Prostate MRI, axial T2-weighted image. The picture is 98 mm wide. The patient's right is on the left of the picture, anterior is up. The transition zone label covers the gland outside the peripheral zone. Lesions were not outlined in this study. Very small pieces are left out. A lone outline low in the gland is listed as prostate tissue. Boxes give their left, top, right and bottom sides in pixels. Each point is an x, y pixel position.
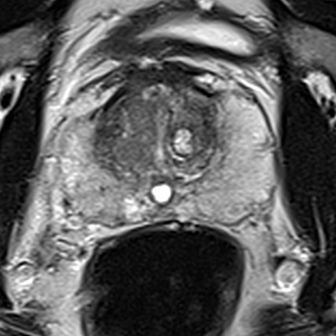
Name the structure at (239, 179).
The peripheral zone (PZ).
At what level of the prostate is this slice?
Mid-gland.
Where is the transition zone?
Box left=98, top=83, right=220, bottom=186.